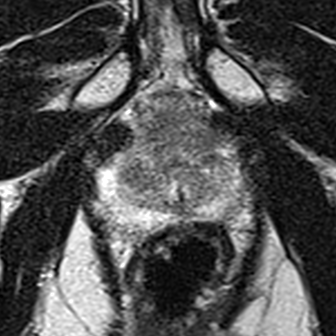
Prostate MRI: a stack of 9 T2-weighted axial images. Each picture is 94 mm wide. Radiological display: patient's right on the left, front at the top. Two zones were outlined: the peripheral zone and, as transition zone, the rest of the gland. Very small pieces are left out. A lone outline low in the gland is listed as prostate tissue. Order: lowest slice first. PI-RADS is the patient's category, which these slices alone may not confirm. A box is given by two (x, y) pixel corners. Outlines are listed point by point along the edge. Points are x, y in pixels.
Picture 1, apex. Peripheral zone (PZ): outline (212, 132) (231, 142) (238, 163) (238, 194) (222, 214) (211, 219) (177, 221) (159, 230) (132, 230) (107, 210) (97, 192) (97, 175) (102, 165) (118, 154) (124, 154) (124, 187) (137, 205) (148, 210) (186, 210) (206, 200) (220, 177) (220, 153).
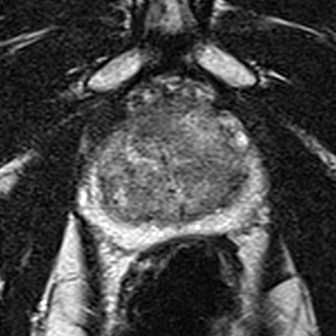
Picture 2, apex. Position of the peripheral zone (PZ): outline (212, 113) (228, 113) (238, 118) (249, 133) (252, 148) (265, 165) (265, 194) (245, 223) (222, 234) (180, 234) (146, 250) (125, 250) (89, 228) (75, 205) (75, 186) (86, 168) (99, 159) (97, 187) (100, 197) (104, 206) (126, 223) (176, 223) (224, 209) (241, 186) (243, 160) (236, 142) (211, 117).
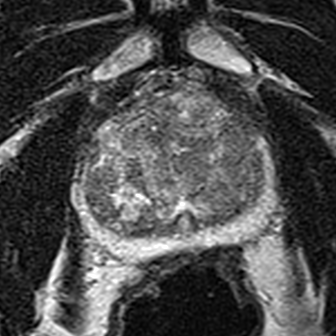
Picture 3, apex. Position of the peripheral zone (PZ): outline (250, 130) (263, 138) (270, 150) (276, 183) (274, 205) (263, 229) (253, 239) (238, 245) (214, 243) (151, 266) (138, 266) (103, 250) (84, 234) (70, 200) (75, 172) (83, 161) (86, 201) (98, 218) (123, 234) (172, 236) (232, 221) (249, 209) (263, 181) (261, 149).
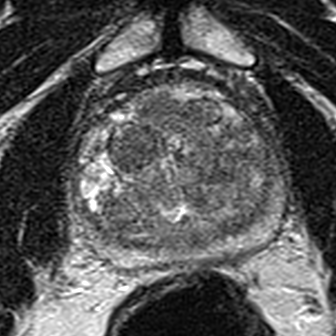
Picture 4, mid-gland. Peripheral zone (PZ): outline (266, 145) (283, 176) (281, 224) (276, 236) (264, 248) (238, 261) (217, 265) (201, 261) (175, 261) (155, 270) (127, 270) (111, 263) (94, 250) (77, 224) (71, 194) (73, 175) (77, 197) (89, 220) (101, 232) (125, 245) (134, 248) (157, 248) (163, 245) (206, 243) (223, 239) (239, 230) (254, 215) (263, 199) (268, 176).
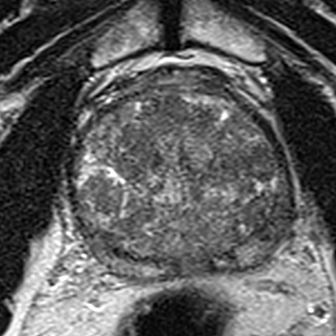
Picture 5, mid-gland. Peripheral zone (PZ): outline (277, 157) (287, 192) (285, 230) (272, 254) (246, 268) (221, 272) (202, 268) (161, 277) (130, 277) (102, 261) (77, 218) (78, 213) (105, 245) (128, 259) (205, 261) (237, 245) (265, 220) (274, 204).
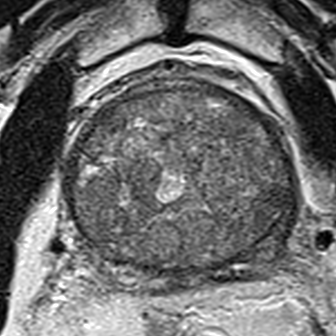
Picture 6, mid-gland. Position of the peripheral zone (PZ): outline (282, 164) (290, 172) (294, 187) (294, 212) (290, 229) (281, 249) (260, 270) (246, 277) (234, 281) (187, 281) (182, 284) (132, 288) (113, 279) (86, 245) (87, 239) (103, 254) (117, 261) (157, 268) (212, 268) (222, 265) (250, 250) (270, 228) (285, 197) (285, 173).
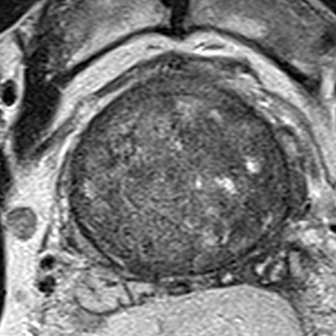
Picture 7, base. Position of the transition zone (TZ): box (75, 82)-(288, 275).
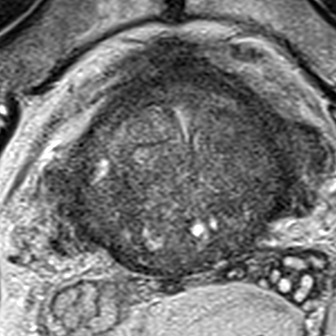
Picture 8, base. Transition zone (TZ): box (86, 89)-(270, 268).
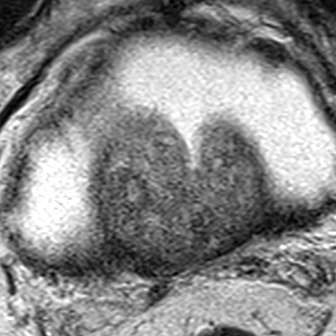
Picture 9, base. Position of the transition zone (TZ): box (104, 127)-(259, 259).
Summary: Largest cross-section: about 62 x 54 mm (transverse x anteroposterior). About 85% of the outlined gland is transition zone. PI-RADS category: 3, equivocal for clinically significant cancer.